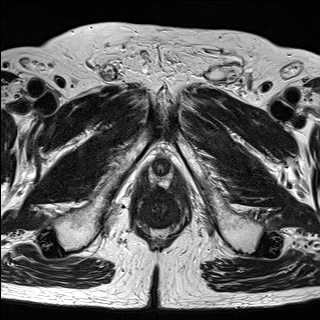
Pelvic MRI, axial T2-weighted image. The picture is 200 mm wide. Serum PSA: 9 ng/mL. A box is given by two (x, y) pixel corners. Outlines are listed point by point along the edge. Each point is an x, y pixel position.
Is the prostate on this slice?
This slice does not pass through the prostate. The slice is inferior to the prostate apex.